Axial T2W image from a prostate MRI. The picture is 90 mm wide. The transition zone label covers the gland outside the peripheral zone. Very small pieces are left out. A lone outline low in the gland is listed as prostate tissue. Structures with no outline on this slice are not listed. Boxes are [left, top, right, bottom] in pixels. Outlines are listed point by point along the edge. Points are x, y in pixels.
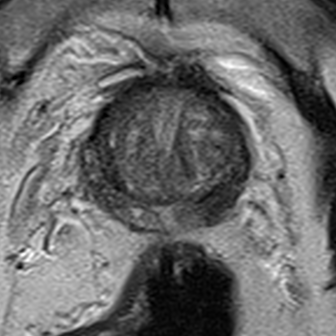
- The slice passes through the prostate at the mid-gland.
- Position of the peripheral zone: outline 89,142 94,144 97,165 104,179 115,190 148,204 178,204 200,199 209,190 225,183 245,148 243,197 229,215 203,227 182,227 167,232 132,227 88,190 80,172 80,154.
- Position of the transition zone (TZ): box [92, 82, 244, 204].
- The gland measures 44 mm transverse by 40 mm anteroposterior on this slice.